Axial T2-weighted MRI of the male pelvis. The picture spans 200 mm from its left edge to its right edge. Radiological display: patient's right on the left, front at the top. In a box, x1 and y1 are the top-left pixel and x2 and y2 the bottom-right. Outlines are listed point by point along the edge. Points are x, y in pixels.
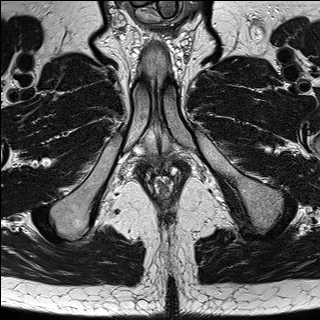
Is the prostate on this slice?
No. The slice is inferior to the prostate apex.